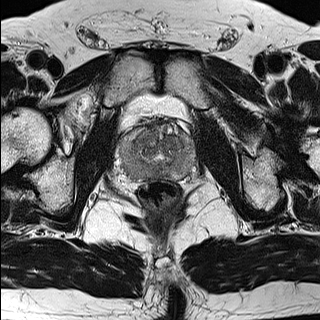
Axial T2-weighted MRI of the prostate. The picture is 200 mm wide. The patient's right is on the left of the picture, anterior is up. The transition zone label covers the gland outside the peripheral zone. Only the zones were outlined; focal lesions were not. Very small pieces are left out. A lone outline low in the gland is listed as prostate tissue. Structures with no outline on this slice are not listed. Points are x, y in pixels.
Level: mid-gland. Peripheral zone: (133, 166). Position of the transition zone: (160, 141). The gland measures 49 mm transverse by 39 mm anteroposterior on this slice.